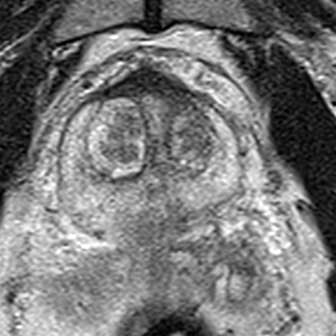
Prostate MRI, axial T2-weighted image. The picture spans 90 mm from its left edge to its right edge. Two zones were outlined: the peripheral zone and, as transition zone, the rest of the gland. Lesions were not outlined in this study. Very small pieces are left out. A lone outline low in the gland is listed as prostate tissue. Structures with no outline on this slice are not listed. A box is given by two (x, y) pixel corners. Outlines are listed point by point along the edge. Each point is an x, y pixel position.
- This slice is at the mid-gland.
- Position of the peripheral zone: outline (100, 95) (101, 108) (85, 129) (85, 172) (98, 183) (142, 186) (203, 171) (218, 153) (218, 134) (204, 99) (232, 126) (239, 143) (239, 182) (232, 196) (210, 211) (131, 235) (100, 230) (78, 216) (59, 187) (59, 140) (78, 109).
- The transition zone is at box (85, 88)-(218, 188).
- The gland measures 49 mm transverse by 39 mm anteroposterior on this slice.
- About 50% of the gland's area here is transition zone.
- The peripheral zone has higher T2 signal than the transition zone.